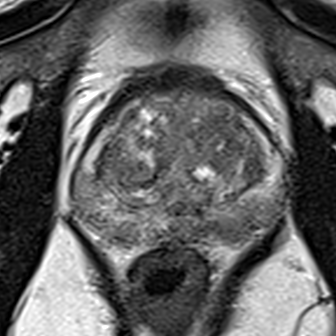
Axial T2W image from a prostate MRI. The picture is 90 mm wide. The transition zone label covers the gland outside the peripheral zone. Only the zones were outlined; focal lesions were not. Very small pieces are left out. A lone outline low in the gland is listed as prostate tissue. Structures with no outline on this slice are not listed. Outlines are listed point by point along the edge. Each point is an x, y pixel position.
{"level": "mid-gland", "peripheral zone": "outline (241, 111) (261, 125) (285, 163) (282, 197) (275, 211) (261, 225) (245, 232) (194, 232) (132, 244) (105, 234) (87, 216) (80, 199) (80, 172) (91, 145) (107, 125) (96, 157) (96, 179) (111, 199) (131, 209) (145, 209) (157, 200) (172, 197) (210, 202) (242, 199) (261, 175) (262, 150) (254, 133) (240, 119)", "transition zone (TZ)": "outline (166, 87) (214, 91) (242, 107) (263, 149) (262, 176) (243, 200) (173, 198) (130, 210) (100, 190) (95, 156) (114, 112)", "transition zone share": "about 65% of the gland's area"}